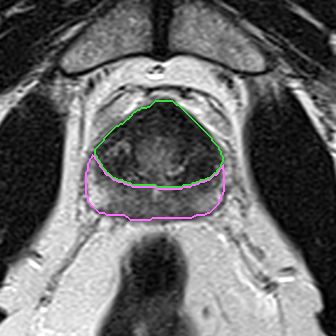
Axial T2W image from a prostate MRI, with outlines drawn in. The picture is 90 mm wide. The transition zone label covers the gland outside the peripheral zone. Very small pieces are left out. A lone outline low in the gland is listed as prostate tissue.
Outlined in magenta: the peripheral zone. The green line outlines the transition zone.
On this slice the prostate is 38 mm wide and 33 mm front to back. The transition zone makes up about 60% of the gland's cross-section. The peripheral zone has higher T2 signal than the transition zone.